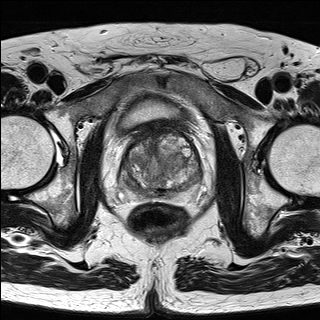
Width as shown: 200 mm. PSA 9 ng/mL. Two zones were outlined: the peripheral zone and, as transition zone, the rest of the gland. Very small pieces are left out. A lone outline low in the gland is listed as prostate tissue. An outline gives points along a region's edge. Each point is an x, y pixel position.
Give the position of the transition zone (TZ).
Outline 160,130 181,133 199,155 196,176 175,191 143,188 125,171 125,155 131,145.
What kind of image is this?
T2-weighted prostate MRI, transverse slice.
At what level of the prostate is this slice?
Mid-gland.
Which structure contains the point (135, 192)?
The peripheral zone (PZ).